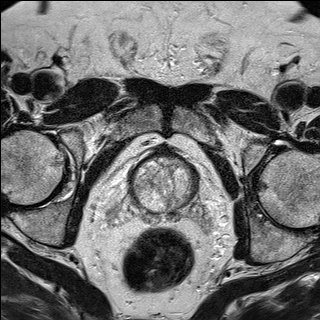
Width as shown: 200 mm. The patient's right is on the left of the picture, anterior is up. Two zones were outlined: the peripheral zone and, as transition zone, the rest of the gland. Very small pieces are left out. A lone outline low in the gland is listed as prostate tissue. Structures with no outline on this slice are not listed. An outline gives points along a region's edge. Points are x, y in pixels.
Findings: Prostate MRI, axial T2-weighted image. The slice passes through the prostate at the mid-gland. Peripheral zone (PZ): outline 193,190 193,197 188,210 182,218 176,222 162,222 159,224 151,224 144,221 140,216 135,197 142,206 151,212 167,214 178,209 184,204 190,197. Position of the transition zone: outline 160,154 184,160 194,175 191,198 168,215 152,214 142,207 129,182 140,163. The gland measures 39 mm transverse by 43 mm anteroposterior on this slice.